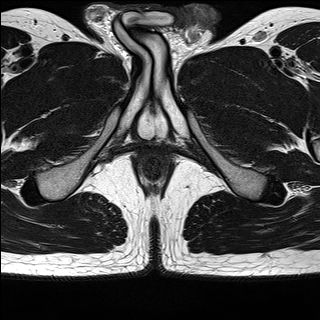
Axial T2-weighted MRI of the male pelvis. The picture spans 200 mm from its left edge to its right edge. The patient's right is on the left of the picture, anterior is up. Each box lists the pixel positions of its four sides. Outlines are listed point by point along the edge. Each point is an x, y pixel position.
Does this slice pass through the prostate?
No. The slice lies below the apex of the gland.